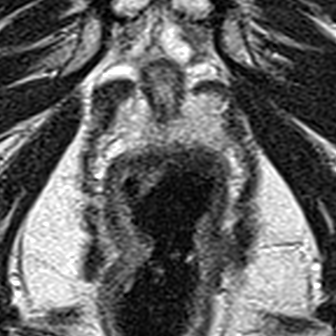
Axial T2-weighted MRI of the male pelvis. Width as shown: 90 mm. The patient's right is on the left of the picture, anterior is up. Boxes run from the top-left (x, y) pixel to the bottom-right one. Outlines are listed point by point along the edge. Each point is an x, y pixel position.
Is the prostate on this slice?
This slice does not pass through the prostate. The slice is inferior to the prostate apex.